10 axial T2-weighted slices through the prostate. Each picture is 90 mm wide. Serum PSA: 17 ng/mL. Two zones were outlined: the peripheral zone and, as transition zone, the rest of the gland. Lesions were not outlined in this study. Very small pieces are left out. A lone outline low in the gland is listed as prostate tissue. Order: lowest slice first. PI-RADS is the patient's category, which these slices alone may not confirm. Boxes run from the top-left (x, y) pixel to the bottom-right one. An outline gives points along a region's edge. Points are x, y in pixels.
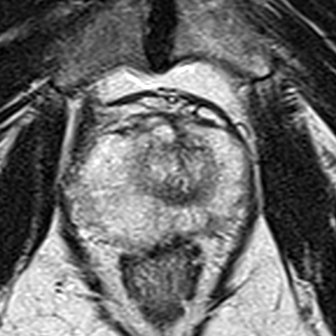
Picture 1, mid-gland. Peripheral zone: box (70, 123) to (248, 249).
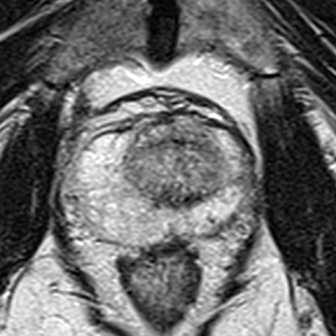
Picture 2. Peripheral zone: outline 208,123 222,126 245,159 243,197 226,223 207,233 176,231 149,246 94,237 70,191 73,165 90,144 109,132 128,133 133,147 126,172 142,191 161,200 202,200 229,180 229,165 211,142.
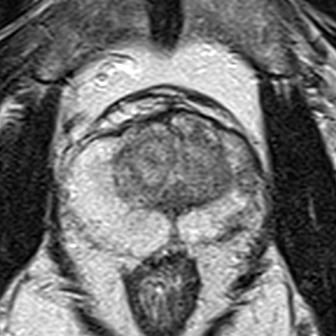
Picture 3, mid-gland. Position of the peripheral zone: outline 211,123 243,138 257,175 245,214 224,233 207,242 168,242 144,254 125,254 97,242 75,221 68,199 70,169 90,144 114,132 122,144 115,162 117,187 131,205 178,216 222,198 231,185 229,167 215,148.
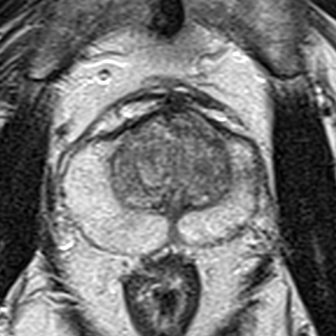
Picture 4, mid-gland. Position of the peripheral zone: outline 230,132 254,147 263,181 259,207 238,235 217,245 173,243 144,257 118,257 82,237 62,183 80,147 121,135 113,163 120,197 137,207 181,208 206,205 226,190.
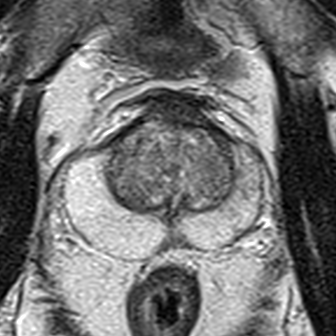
Picture 5, mid-gland. The peripheral zone is at outline 228,137 259,159 262,203 242,240 212,249 170,249 132,261 89,244 70,222 66,172 78,156 104,144 113,147 105,168 108,185 132,209 204,212 216,207 229,189.
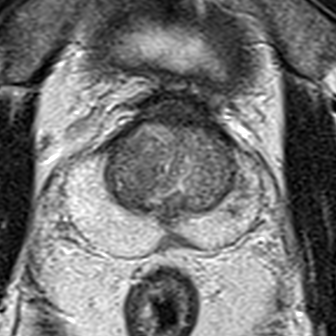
Picture 6, mid-gland. Position of the peripheral zone: outline 230,143 257,171 264,204 255,229 230,247 208,251 173,242 142,258 127,258 106,254 80,235 66,190 66,175 78,161 106,151 121,202 140,212 188,214 217,205 236,184 238,162.
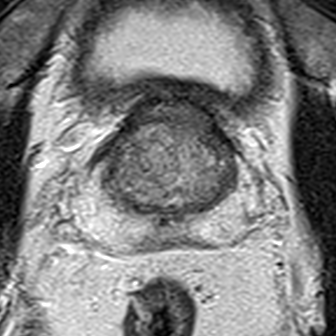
Picture 7, mid-gland. The peripheral zone is at outline 104,151 110,154 110,191 128,205 167,216 195,214 221,200 234,178 235,152 259,184 250,230 228,247 108,249 96,244 77,222 77,200 91,162.
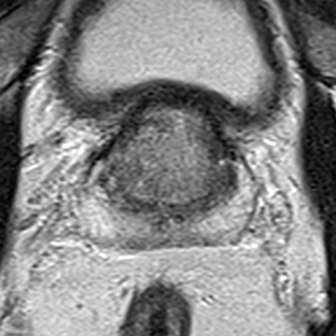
Picture 8, base. Position of the peripheral zone: outline 234,145 248,172 250,213 243,230 230,240 209,247 106,244 92,240 80,228 87,186 100,161 110,189 125,202 156,212 185,214 220,200.
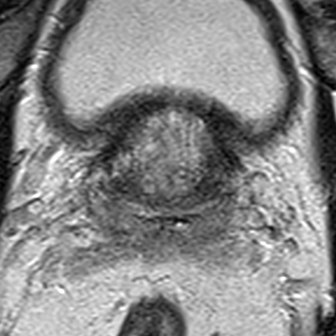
Picture 9, base. Peripheral zone: outline 233,154 238,200 226,228 209,240 174,242 129,235 105,223 91,203 89,180 101,161 137,200 172,207 197,205 219,183.
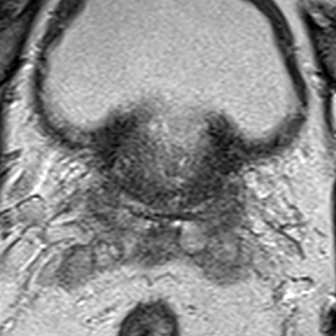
Picture 10, base. Position of the transition zone: box (115, 109) to (220, 198).
Summary: Largest cross-section: about 53 x 38 mm (transverse x anteroposterior). About 50% of the outlined gland is transition zone. About 50% of the outlined gland is peripheral zone. PI-RADS 2: clinically significant cancer unlikely.